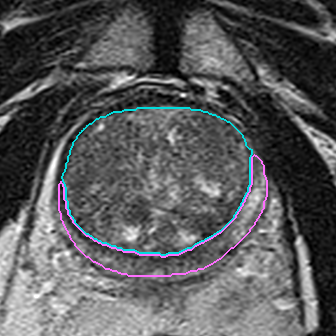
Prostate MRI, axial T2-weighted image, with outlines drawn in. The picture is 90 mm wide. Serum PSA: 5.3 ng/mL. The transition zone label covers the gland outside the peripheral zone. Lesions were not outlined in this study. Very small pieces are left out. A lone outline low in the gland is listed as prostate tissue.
The magenta line outlines the peripheral zone. The cyan line outlines the transition zone (TZ).
This slice is at the mid-gland. About 80% of the gland's area here is transition zone.